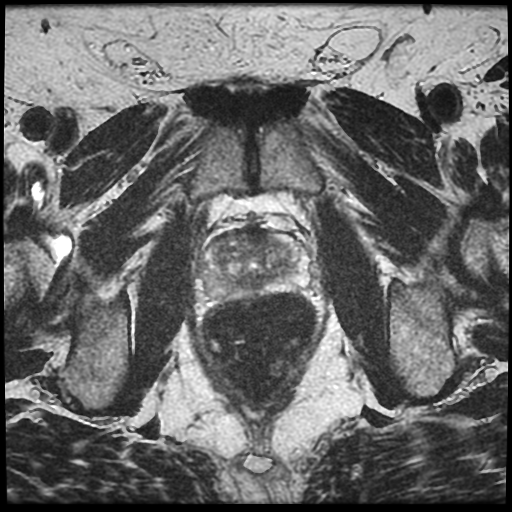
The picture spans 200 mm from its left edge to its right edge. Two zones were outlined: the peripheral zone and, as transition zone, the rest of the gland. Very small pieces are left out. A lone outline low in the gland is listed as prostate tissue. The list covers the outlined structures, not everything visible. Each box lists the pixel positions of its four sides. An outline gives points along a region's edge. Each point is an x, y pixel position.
{"study": "Axial T2W image from a prostate MRI", "level": "mid-gland", "peripheral zone (PZ)": "outline (267, 232) (289, 236) (303, 246) (311, 261) (308, 285) (301, 290) (280, 291) (239, 300) (219, 301) (211, 296) (206, 288) (204, 265) (205, 255) (216, 242) (221, 271) (230, 280) (256, 287) (276, 280) (290, 269) (293, 263) (290, 250) (279, 239)", "transition zone (TZ)": "box left=217, top=229, right=293, bottom=287", "transition zone share": "about 55% of the gland's area", "peripheral zone signal": "hyperintense to the transition zone"}